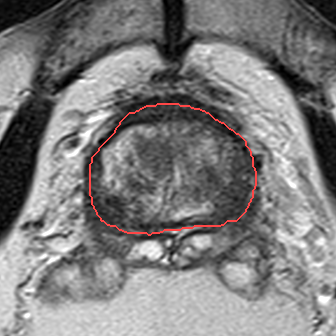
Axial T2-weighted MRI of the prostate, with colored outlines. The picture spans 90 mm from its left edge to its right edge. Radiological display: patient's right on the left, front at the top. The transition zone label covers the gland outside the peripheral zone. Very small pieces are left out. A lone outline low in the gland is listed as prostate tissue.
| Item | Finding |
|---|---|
| Red | transition zone (TZ) |